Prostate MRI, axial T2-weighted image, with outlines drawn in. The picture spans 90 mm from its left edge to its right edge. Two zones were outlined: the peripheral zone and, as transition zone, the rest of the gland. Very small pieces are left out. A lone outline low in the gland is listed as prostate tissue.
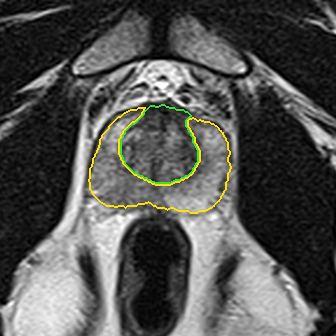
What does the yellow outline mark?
The peripheral zone.
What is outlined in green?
The transition zone.
Level: mid-gland. The peripheral zone is hyperintense to the transition zone.